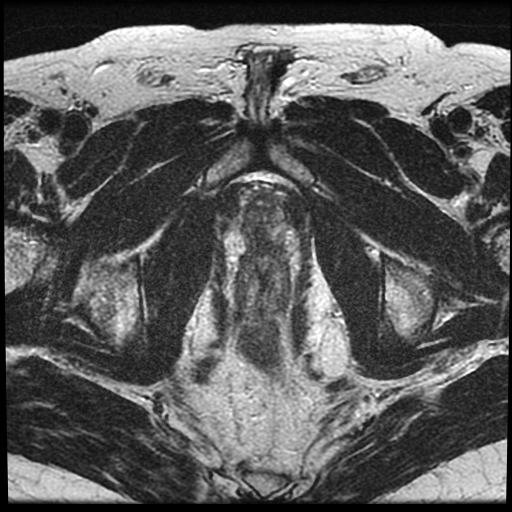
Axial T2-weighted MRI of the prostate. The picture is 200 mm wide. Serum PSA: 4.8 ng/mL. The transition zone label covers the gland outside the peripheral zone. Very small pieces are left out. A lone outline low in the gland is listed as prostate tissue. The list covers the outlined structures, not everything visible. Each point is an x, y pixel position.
The slice passes through the prostate at the apex. Outlined prostate tissue: (262, 209).